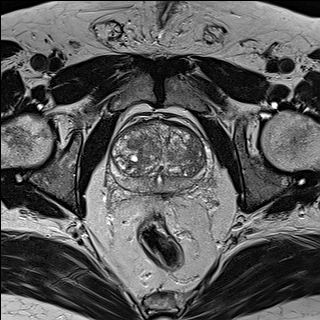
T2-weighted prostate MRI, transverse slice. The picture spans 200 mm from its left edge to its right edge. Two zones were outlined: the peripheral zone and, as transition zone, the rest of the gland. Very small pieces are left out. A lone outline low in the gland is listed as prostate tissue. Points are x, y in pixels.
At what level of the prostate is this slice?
Mid-gland.
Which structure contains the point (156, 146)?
The transition zone.
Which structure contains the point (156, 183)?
The peripheral zone.